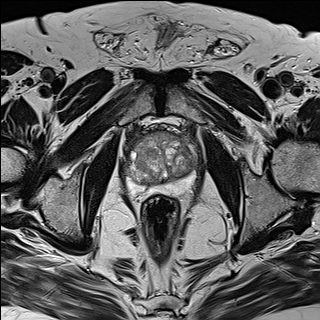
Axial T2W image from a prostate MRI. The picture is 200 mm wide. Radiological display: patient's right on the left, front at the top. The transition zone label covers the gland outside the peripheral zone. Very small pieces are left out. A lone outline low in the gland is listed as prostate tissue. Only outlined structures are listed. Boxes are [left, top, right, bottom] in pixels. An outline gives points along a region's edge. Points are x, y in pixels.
- Position of the peripheral zone (PZ): outline 190,171 195,172 195,179 192,185 184,192 176,195 154,193 142,200 138,200 130,197 125,189 125,176 128,175 133,180 143,185 149,185 165,183 177,179.
- Transition zone (TZ): box [125, 131, 195, 185].
- On this slice the prostate is 44 mm wide and 43 mm front to back.
- The peripheral zone is hyperintense to the transition zone.